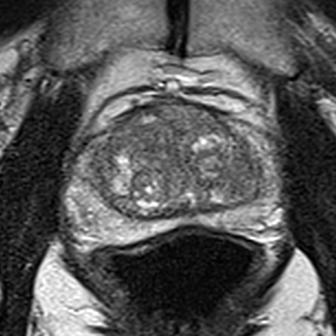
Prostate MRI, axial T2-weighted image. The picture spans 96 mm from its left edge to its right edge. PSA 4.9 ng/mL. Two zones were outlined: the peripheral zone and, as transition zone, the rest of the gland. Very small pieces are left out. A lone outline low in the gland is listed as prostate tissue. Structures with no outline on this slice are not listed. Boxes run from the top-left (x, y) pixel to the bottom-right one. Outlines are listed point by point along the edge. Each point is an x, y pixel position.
Position of the peripheral zone: outline 121,111 129,115 95,156 100,192 119,211 162,217 186,211 221,211 251,200 260,187 260,166 240,137 215,117 217,112 266,130 280,144 282,193 275,208 251,228 181,228 152,239 117,239 98,233 71,203 71,172 76,158. Position of the transition zone (TZ): box (95, 103) to (260, 217). The gland measures 60 mm transverse by 39 mm anteroposterior on this slice. About 65% of the gland's area here is transition zone. The peripheral zone has higher T2 signal than the transition zone.